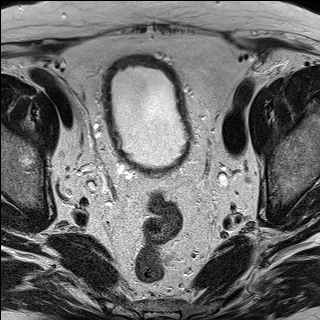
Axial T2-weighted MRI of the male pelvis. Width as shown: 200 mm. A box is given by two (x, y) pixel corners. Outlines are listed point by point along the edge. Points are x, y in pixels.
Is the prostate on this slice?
No. The slice lies above the base of the gland.